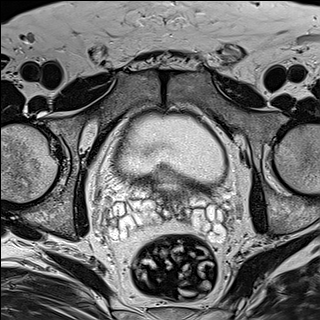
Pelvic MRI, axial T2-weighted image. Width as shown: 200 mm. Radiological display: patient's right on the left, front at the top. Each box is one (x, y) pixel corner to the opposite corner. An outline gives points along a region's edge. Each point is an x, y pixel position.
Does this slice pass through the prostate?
This slice does not pass through the prostate. The slice is superior to the prostate base.